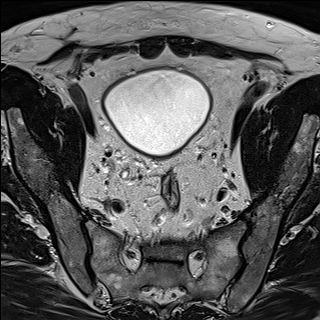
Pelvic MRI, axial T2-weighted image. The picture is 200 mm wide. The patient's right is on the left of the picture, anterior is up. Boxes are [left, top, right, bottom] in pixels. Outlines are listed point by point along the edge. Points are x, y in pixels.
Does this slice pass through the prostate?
No. The slice is superior to the prostate base.